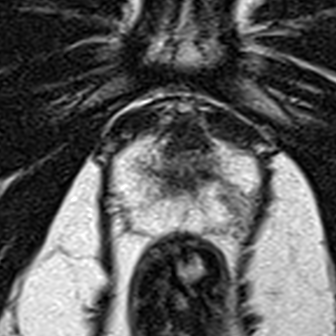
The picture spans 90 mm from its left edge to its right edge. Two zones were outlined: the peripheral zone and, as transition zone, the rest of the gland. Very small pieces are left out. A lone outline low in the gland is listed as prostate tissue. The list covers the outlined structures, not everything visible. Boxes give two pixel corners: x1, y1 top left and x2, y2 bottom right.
- Axial T2-weighted MRI of the prostate.
- This slice is at the apex.
- Position of the peripheral zone (PZ): box x1=115 y1=133 x2=262 y2=238.
- The transition zone is at box x1=169 y1=150 x2=206 y2=182.
- The gland measures 39 mm transverse by 28 mm anteroposterior on this slice.
- The peripheral zone has higher T2 signal than the transition zone.